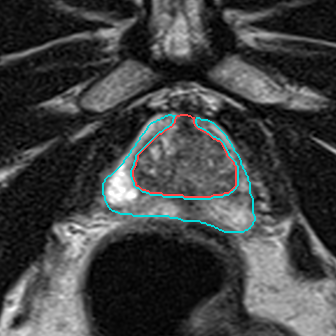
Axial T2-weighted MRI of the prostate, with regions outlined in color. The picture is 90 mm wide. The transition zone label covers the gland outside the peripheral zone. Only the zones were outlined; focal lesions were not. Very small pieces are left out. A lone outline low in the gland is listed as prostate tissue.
The cyan line outlines the peripheral zone (PZ). Outlined in red: the transition zone (TZ).
On this slice the prostate is 41 mm wide and 32 mm front to back. About 50% of the gland's area here is transition zone. The peripheral zone is hyperintense to the transition zone.